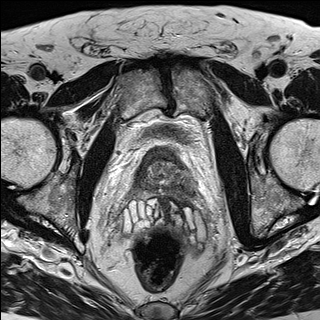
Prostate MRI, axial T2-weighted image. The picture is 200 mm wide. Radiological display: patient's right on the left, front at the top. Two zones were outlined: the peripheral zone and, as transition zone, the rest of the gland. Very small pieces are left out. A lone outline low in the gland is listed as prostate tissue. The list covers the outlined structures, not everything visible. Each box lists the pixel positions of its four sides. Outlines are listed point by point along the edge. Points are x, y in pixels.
The slice passes through the prostate at the base. Position of the peripheral zone (PZ): outline (166, 146) (182, 157) (198, 187) (197, 198) (181, 201) (135, 190) (136, 172) (145, 157) (153, 148), except outline (155, 159) (172, 161) (180, 166) (181, 187) (162, 190) (146, 182) (144, 169) (151, 160). The transition zone (TZ) is at box left=144, top=159, right=182, bottom=190.